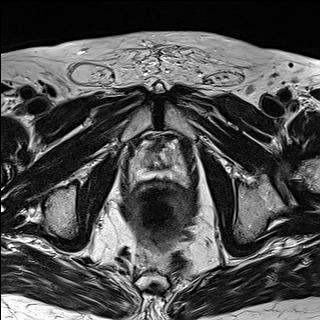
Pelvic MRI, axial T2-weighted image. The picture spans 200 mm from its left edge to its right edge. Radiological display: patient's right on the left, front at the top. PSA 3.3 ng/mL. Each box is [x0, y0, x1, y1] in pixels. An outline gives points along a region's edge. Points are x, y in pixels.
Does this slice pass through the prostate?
Yes.
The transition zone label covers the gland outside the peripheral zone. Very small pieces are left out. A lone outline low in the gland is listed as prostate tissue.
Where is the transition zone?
Outline 150,143 164,143 172,151 173,162 170,168 156,172 144,166 142,157.
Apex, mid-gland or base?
Apex.
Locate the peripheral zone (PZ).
Outline 150,143 142,158 144,165 148,169 157,172 169,168 173,161 172,152 164,143 172,144 181,151 184,157 185,169 179,178 174,180 154,179 138,181 132,176 129,168 130,159 140,146.